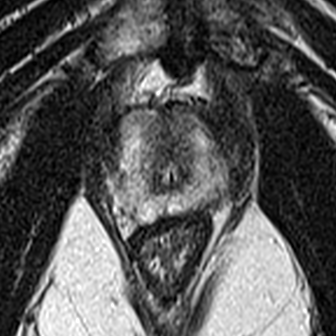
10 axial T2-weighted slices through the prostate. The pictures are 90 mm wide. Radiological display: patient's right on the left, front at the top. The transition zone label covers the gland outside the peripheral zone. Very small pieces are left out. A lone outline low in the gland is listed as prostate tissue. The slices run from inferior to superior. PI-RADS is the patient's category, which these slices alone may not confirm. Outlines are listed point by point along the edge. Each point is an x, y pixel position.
Picture 1, apex. The peripheral zone (PZ) is at outline 153,103 160,106 160,119 137,164 146,185 176,189 198,171 200,156 184,128 184,115 189,110 211,126 226,158 228,175 209,201 163,217 141,218 128,210 116,181 114,132 126,113.
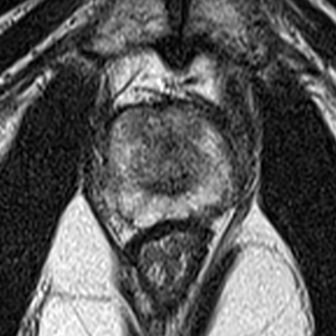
Picture 2, apex. The peripheral zone (PZ) is at outline 189,103 209,113 230,143 235,157 233,191 220,206 206,213 137,224 123,214 109,177 109,135 114,122 124,110 142,105 146,126 132,152 135,179 145,189 172,192 185,187 202,167 202,151 186,106.
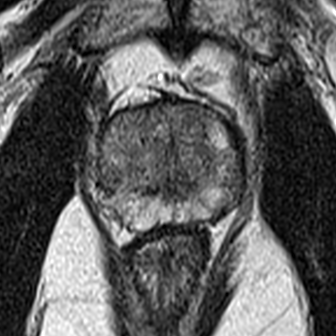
Picture 3, mid-gland. The peripheral zone (PZ) is at outline 205,109 226,125 242,157 242,182 235,198 221,210 197,220 164,225 134,225 122,220 109,205 100,180 102,139 109,123 116,116 121,118 123,169 133,184 150,194 175,194 196,180 212,159 212,147 202,123.
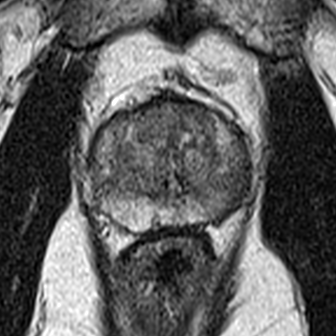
Picture 4, mid-gland. Position of the peripheral zone (PZ): outline 226,124 237,134 247,156 247,181 240,198 224,212 178,225 131,227 119,222 100,203 93,187 93,162 108,128 112,170 131,189 149,199 178,201 206,189 226,162 228,147 223,135.
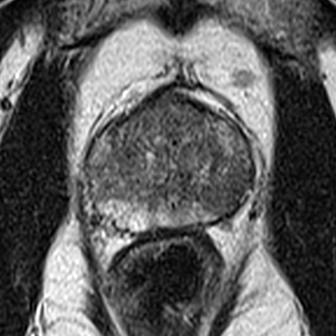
Picture 5, mid-gland. Position of the peripheral zone (PZ): outline 95,151 133,198 153,206 217,206 251,184 233,210 215,220 176,229 126,229 110,222 91,199 88,170.
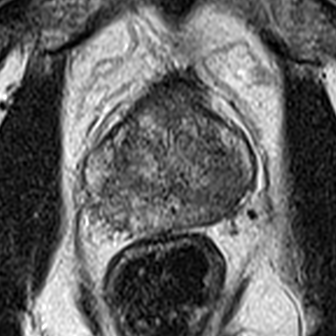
Picture 6. Position of the transition zone: outline 169,88 200,93 236,124 250,148 252,180 236,204 199,221 122,221 92,194 94,158 134,107.
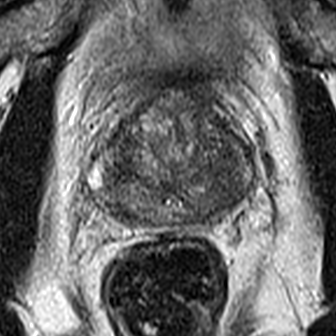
Picture 7. Position of the transition zone: outline 164,88 198,91 226,116 248,146 252,178 242,198 214,215 178,226 131,223 98,201 92,164 131,112.
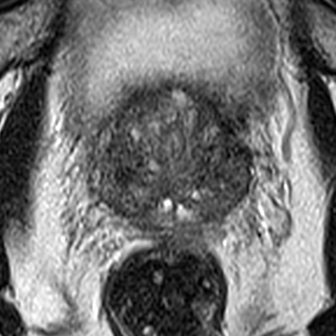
Picture 8, base. Position of the transition zone: outline 161,91 203,96 236,129 250,160 236,204 187,221 134,221 102,197 96,165 104,145 137,102.
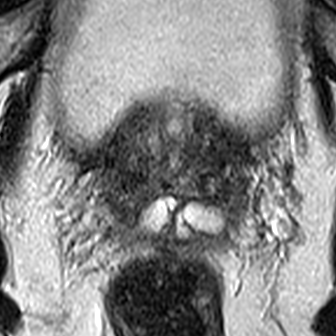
Picture 9, base. Transition zone: outline 156,98 204,102 231,127 248,167 239,199 173,198 139,216 113,206 103,179 108,149 133,110.
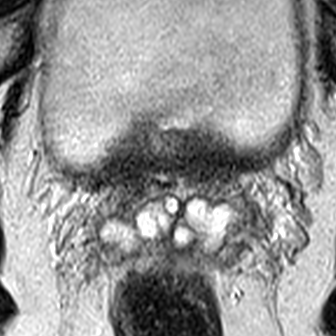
Picture 10, base. The transition zone is at outline 158,125 207,137 215,150 212,170 194,179 145,172 134,159 134,143.
{"gland": "44 x 36 mm (transverse x anteroposterior) at its widest", "transition zone": "about 75% of the outlined gland", "peripheral zone": "about 25% of the outlined gland", "PI-RADS": "3 (equivocal for clinically significant cancer)"}